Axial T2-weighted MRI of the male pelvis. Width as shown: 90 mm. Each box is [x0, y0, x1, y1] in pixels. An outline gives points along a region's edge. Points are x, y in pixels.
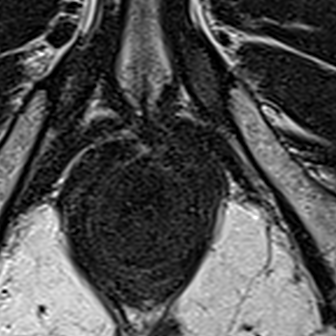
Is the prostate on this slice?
No. The slice lies below the apex of the gland.